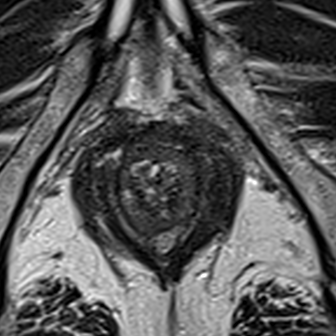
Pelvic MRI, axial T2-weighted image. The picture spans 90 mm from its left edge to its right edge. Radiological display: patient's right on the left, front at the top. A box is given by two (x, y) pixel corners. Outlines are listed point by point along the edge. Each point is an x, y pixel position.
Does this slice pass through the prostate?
No. The slice lies below the apex of the gland.